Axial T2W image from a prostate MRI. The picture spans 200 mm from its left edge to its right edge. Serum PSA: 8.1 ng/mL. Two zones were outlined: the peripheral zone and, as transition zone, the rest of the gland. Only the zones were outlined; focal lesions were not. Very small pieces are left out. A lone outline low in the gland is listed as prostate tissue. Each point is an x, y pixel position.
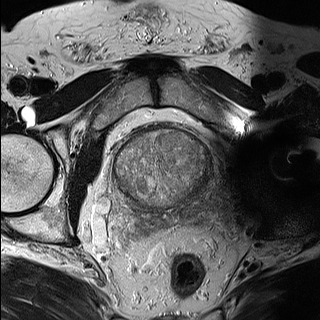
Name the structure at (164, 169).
The transition zone (TZ).